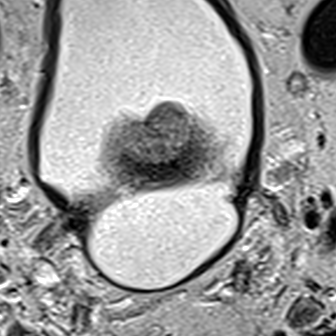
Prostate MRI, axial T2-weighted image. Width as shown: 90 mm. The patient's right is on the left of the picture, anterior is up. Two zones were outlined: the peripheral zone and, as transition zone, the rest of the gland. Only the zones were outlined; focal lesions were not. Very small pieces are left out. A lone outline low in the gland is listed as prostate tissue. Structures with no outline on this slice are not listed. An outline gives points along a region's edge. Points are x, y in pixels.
Level: base. Position of the transition zone (TZ): outline (165, 104) (187, 112) (190, 130) (179, 151) (153, 158) (139, 147) (139, 131).